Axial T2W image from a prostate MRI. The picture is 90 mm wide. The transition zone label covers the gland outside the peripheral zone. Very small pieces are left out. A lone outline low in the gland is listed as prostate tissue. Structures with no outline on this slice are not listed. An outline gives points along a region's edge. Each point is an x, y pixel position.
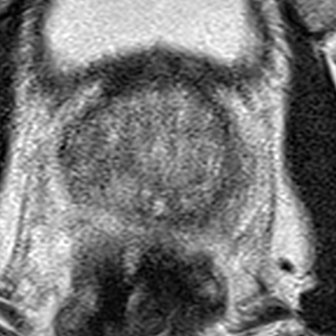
Findings: Peripheral zone: outline (73, 130) (77, 130) (64, 156) (64, 170) (73, 196) (88, 206) (138, 209) (158, 218) (185, 216) (199, 209) (220, 186) (227, 165) (228, 140) (241, 172) (241, 206) (229, 224) (219, 232) (209, 237) (184, 241) (79, 223) (59, 210) (47, 191) (45, 180) (47, 159) (52, 149). The transition zone (TZ) is at outline (173, 84) (196, 89) (228, 130) (216, 195) (175, 219) (76, 202) (63, 155) (79, 122) (132, 91). The gland measures 53 mm transverse by 42 mm anteroposterior on this slice. About 75% of the gland's area here is transition zone.